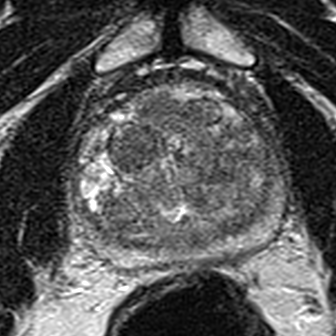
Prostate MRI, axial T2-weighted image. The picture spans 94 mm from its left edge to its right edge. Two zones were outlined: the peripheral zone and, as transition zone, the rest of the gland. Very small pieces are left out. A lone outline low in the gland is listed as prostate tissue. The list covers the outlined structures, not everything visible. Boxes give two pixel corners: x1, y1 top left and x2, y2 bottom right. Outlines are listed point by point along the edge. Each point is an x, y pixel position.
Findings: The slice passes through the prostate at the mid-gland. Position of the peripheral zone (PZ): outline 266,145 283,176 281,224 276,236 264,248 238,261 217,265 201,261 175,261 155,270 127,270 111,263 94,250 77,224 71,194 73,175 77,197 89,220 101,232 125,245 134,248 157,248 163,245 206,243 223,239 239,230 254,215 263,199 268,176. Transition zone: box x1=75 y1=86 x2=268 y2=248. The transition zone makes up about 80% of the gland's cross-section.